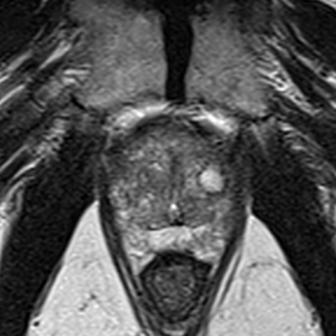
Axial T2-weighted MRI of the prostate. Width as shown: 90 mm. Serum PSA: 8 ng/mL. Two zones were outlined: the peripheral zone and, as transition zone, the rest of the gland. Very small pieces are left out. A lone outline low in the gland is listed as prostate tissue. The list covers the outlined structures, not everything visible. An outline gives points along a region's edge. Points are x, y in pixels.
Findings: This slice is at the apex. Position of the peripheral zone: outline (233, 173) (238, 176) (238, 192) (231, 220) (219, 237) (195, 249) (174, 252) (133, 249) (114, 225) (114, 208) (119, 208) (137, 226) (194, 228) (210, 217). Position of the transition zone (TZ): outline (154, 125) (199, 129) (234, 159) (218, 206) (195, 229) (136, 227) (108, 198) (113, 152). The peripheral zone has higher T2 signal than the transition zone.